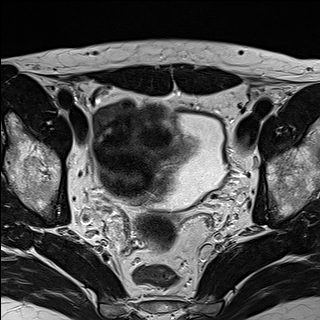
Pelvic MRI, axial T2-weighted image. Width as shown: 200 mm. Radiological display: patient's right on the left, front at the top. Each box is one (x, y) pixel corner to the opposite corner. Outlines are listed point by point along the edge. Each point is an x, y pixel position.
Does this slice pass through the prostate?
No. The slice is superior to the prostate base.